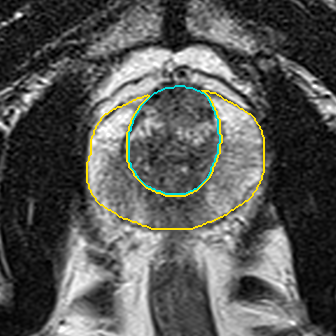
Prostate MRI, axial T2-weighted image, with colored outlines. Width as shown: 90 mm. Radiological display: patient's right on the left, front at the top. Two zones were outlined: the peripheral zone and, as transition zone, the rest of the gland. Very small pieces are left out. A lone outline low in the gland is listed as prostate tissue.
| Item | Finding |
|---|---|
| Yellow | peripheral zone (PZ) |
| Cyan | transition zone |
The slice passes through the prostate at the mid-gland. The gland measures 48 mm transverse by 39 mm anteroposterior on this slice. The transition zone makes up about 40% of the gland's cross-section. The peripheral zone is hyperintense to the transition zone.